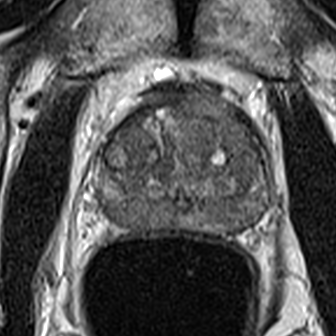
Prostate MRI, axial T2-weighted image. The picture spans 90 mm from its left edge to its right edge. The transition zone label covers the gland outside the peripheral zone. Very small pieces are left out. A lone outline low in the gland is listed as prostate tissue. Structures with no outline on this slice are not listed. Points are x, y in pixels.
This slice is at the mid-gland. Peripheral zone: (227, 212). The transition zone (TZ) is at (198, 147).